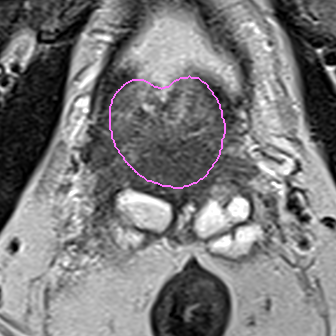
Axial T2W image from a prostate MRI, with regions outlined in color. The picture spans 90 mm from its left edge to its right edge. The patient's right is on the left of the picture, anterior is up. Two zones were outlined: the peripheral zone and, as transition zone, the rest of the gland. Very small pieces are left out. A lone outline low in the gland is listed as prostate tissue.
- Outlined in magenta: the transition zone.
The slice passes through the prostate at the base.